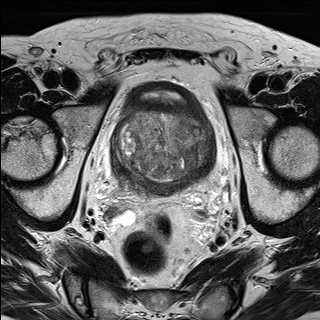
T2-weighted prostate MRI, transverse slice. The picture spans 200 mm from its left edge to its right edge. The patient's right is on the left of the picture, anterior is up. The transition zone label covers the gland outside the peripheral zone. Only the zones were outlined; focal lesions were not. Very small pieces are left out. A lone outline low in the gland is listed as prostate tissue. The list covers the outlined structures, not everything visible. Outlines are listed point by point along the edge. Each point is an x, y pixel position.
{"transition zone": "outline 147,108 200,117 213,136 207,162 197,171 168,182 149,182 131,173 118,151 118,133 132,114"}